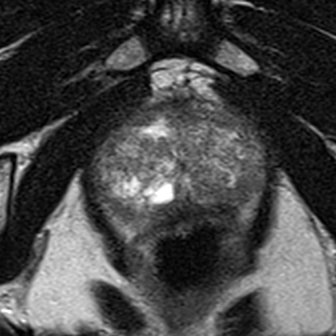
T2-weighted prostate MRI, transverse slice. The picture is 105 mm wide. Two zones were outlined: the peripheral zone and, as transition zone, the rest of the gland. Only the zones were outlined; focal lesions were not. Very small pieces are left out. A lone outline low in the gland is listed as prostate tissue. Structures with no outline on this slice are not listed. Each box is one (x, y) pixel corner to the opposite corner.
{"level": "apex", "outlined prostate tissue": "box (91, 96) to (265, 220)"}